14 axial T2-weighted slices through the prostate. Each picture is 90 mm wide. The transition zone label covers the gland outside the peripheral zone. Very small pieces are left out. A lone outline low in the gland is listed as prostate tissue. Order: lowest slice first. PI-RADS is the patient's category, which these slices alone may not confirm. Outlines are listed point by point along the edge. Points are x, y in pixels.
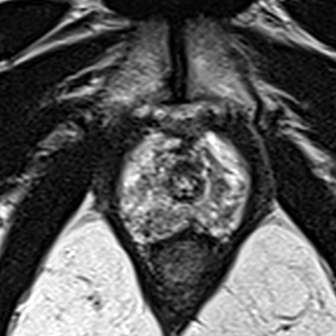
Picture 1, apex. The transition zone (TZ) is at outline 174,126 199,132 195,153 209,172 201,196 186,205 169,203 153,182 156,157 151,135.
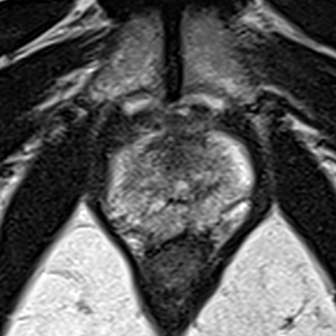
Picture 2, apex. The transition zone (TZ) is at outline 177,122 208,126 206,147 215,163 208,191 188,202 157,197 140,175 140,157 155,126.
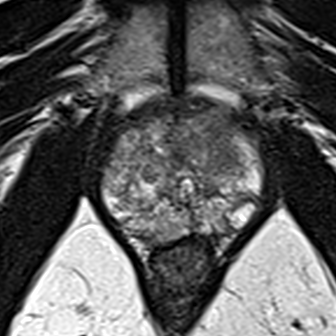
Picture 3, apex. The transition zone (TZ) is at outline 191,112 236,127 230,138 242,165 232,191 191,210 153,210 128,198 118,166 134,127.
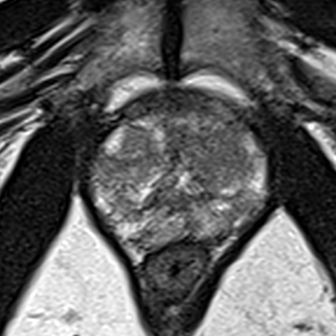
Picture 4, apex. Transition zone (TZ): outline 195,105 219,105 250,127 240,145 249,171 231,198 133,207 91,176 97,149 122,124.
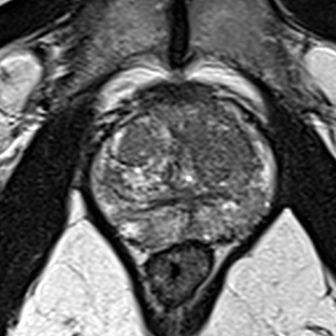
Picture 5, mid-gland. The transition zone (TZ) is at outline 169,98 230,110 256,151 241,196 147,209 114,191 107,163 116,125.
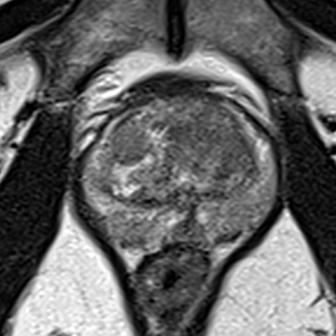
Picture 6, mid-gland. Transition zone (TZ): outline 178,93 230,106 251,142 249,184 216,203 118,203 97,168 111,123 148,98.
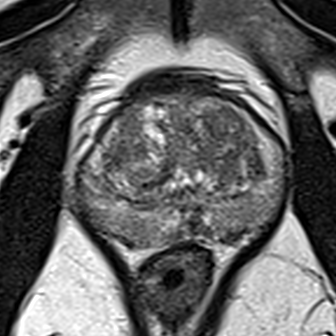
Picture 7, mid-gland. The transition zone (TZ) is at outline 158,91 229,101 258,135 258,179 216,196 182,177 147,205 125,203 104,179 104,147 114,115.
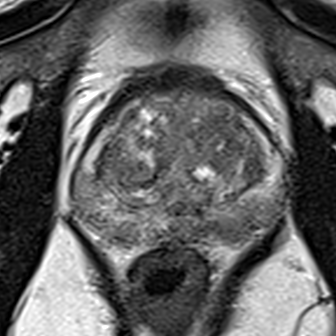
Picture 8, mid-gland. Position of the transition zone (TZ): outline 166,87 214,91 242,107 263,149 262,176 243,200 173,198 130,210 100,190 95,156 114,112.
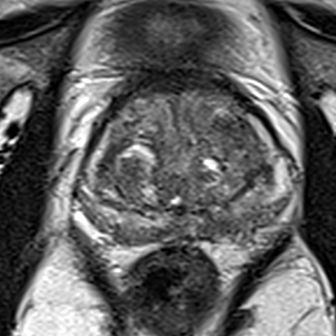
Picture 9, mid-gland. Transition zone (TZ): outline 163,87 208,88 243,107 259,139 259,166 245,190 221,202 162,200 147,211 105,199 98,166 110,119 130,99.
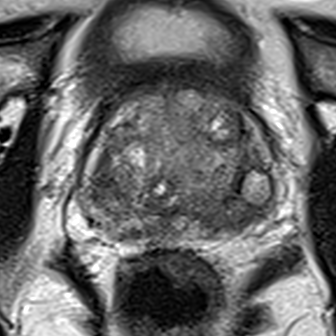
Picture 10. The transition zone (TZ) is at outline 168,85 224,94 267,129 280,182 257,224 123,239 88,216 80,182 95,136 125,101.
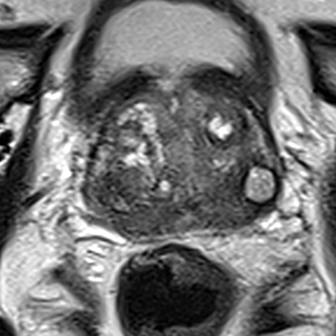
Picture 11, base. Transition zone (TZ): outline 158,91 228,96 262,127 274,190 257,219 226,231 126,235 93,213 86,169 100,132 122,105.
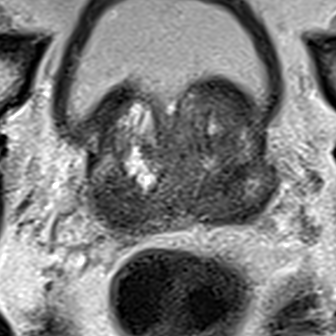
Picture 12, base. Position of the transition zone (TZ): outline 198,92 241,105 265,149 268,197 235,225 111,221 92,192 92,158 111,118 138,99 171,111.
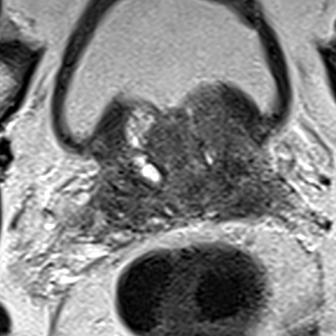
Picture 13, base. Transition zone (TZ): outline 199,96 221,98 242,117 251,140 246,183 202,217 151,217 129,207 107,176 116,119 138,107 171,117.
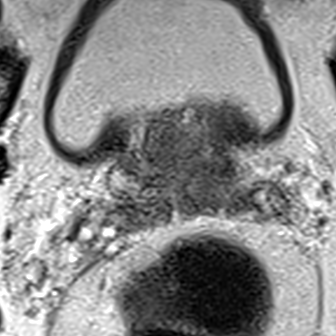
Picture 14, base. The transition zone (TZ) is at outline 190,115 212,119 224,130 230,144 225,171 198,186 138,179 121,150 128,128 141,117.
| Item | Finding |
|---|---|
| Gland | 55 x 42 mm (transverse x anteroposterior) at its widest |
| Transition zone | about 70% of the outlined gland |
| Peripheral zone | about 30% of the outlined gland |
| PI-RADS | 5 (clinically significant cancer highly likely) |